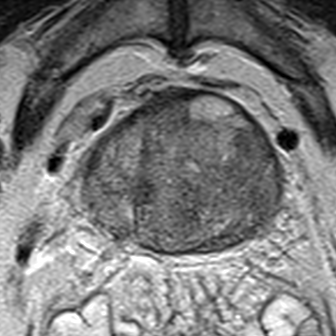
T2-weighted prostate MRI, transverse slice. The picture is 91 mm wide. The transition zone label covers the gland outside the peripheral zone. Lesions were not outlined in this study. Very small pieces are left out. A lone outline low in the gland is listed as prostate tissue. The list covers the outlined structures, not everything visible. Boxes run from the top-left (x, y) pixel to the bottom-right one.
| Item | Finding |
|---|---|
| Transition zone | box (88, 96) to (275, 253) |